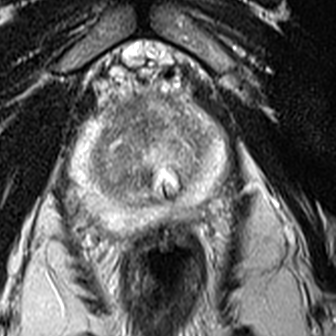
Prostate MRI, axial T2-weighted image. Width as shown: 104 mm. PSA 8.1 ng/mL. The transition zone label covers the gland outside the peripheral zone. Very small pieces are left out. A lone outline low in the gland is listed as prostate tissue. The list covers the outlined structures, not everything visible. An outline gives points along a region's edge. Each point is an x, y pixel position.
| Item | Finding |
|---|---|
| Level | apex |
| Peripheral zone | outline 195,106 221,128 229,150 229,165 223,183 197,214 188,218 162,220 132,232 122,232 106,226 76,200 68,164 80,132 97,115 104,118 104,127 92,151 90,162 96,182 107,196 132,206 145,206 179,192 205,158 205,135 |
| Transition zone | outline 141,92 176,94 196,105 206,159 174,197 131,207 103,195 89,158 103,126 97,113 |
| Peripheral zone signal | hyperintense to the transition zone |